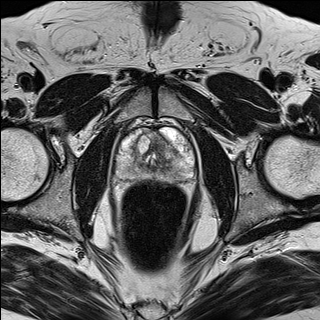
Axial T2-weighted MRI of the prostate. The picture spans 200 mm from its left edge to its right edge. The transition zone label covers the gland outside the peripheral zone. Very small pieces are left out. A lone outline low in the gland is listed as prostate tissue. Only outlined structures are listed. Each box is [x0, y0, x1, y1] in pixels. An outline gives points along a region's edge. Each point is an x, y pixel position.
This slice is at the mid-gland. Peripheral zone: outline 161,127 177,128 189,141 195,156 193,177 188,181 171,181 155,176 133,181 121,180 115,170 116,154 122,140 131,131 138,128 148,128 151,130 139,140 133,148 133,159 137,165 145,171 159,172 165,170 173,163 178,153 156,130. Position of the transition zone: box [133, 130, 178, 172]. On this slice the prostate is 50 mm wide and 34 mm front to back. The peripheral zone has higher T2 signal than the transition zone.